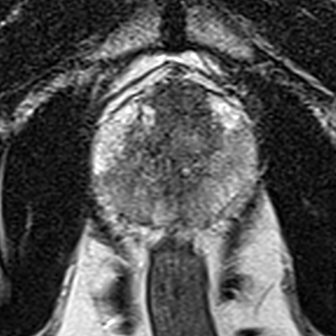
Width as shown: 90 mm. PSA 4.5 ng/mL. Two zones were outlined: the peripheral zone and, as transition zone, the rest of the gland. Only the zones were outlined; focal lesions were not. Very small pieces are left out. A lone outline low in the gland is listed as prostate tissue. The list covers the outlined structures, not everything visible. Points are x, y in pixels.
T2-weighted prostate MRI, transverse slice. This slice is at the mid-gland. Peripheral zone: (227, 179). Position of the transition zone (TZ): (173, 134). On this slice the prostate is 43 mm wide and 39 mm front to back. The transition zone makes up about 35% of the gland's cross-section. The peripheral zone is hyperintense to the transition zone.